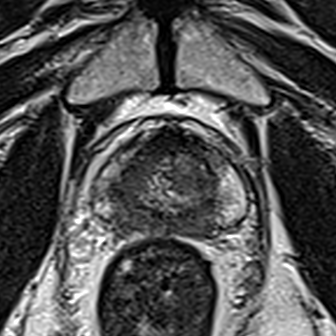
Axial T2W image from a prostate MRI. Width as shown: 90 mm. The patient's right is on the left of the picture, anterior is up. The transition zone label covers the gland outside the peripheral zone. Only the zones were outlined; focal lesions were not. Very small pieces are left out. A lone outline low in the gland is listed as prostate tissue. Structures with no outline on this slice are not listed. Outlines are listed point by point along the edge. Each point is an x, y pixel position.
This slice is at the mid-gland. The peripheral zone (PZ) is at outline 206,146 234,164 250,194 248,215 231,230 214,235 162,235 113,228 96,211 91,194 101,170 115,156 135,147 138,155 117,192 128,207 145,214 185,214 199,207 217,192 217,176 206,157. The transition zone is at outline 165,129 208,145 218,193 186,215 144,215 116,193 137,147. The gland measures 43 mm transverse by 28 mm anteroposterior on this slice. About 50% of the gland's area here is transition zone. The peripheral zone has higher T2 signal than the transition zone.